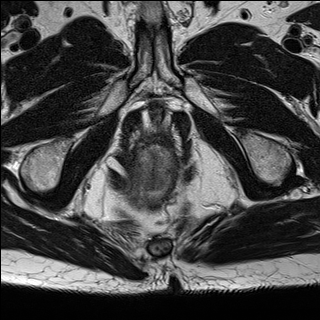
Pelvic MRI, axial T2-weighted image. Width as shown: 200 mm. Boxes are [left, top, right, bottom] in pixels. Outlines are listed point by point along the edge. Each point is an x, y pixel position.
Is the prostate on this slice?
The prostate is not on this slice. The slice is inferior to the prostate apex.